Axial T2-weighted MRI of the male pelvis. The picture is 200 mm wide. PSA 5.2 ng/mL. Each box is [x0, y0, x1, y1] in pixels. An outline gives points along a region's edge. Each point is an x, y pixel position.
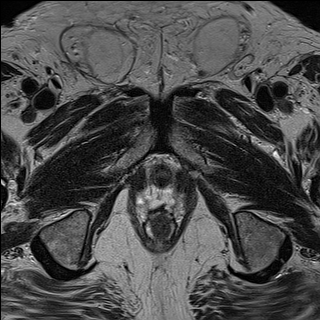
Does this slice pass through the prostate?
This slice does not pass through the prostate. The slice is inferior to the prostate apex.